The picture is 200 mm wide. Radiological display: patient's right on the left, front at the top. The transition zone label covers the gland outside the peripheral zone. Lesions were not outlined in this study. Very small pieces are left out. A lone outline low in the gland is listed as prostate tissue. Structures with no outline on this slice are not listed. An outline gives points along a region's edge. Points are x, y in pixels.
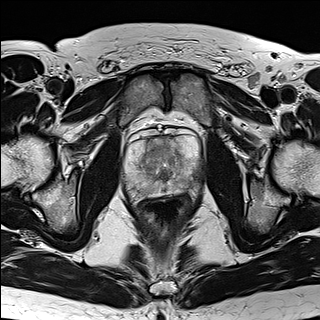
{"study": "T2-weighted prostate MRI, transverse slice", "peripheral zone": "outline 185,134 197,137 201,142 202,151 195,177 187,189 175,193 151,194 141,191 126,179 124,162 126,148 134,141 148,138 147,153 139,163 141,168 153,180 165,180 172,177 178,171 181,160 177,152 170,147 168,136", "transition zone (TZ)": "outline 162,135 168,136 170,146 180,155 181,165 173,177 152,180 138,162 147,152 148,138", "gland size": "49 x 38 mm (transverse x anteroposterior)", "transition zone share": "about 35% of the gland's area", "peripheral zone signal": "hyperintense to the transition zone"}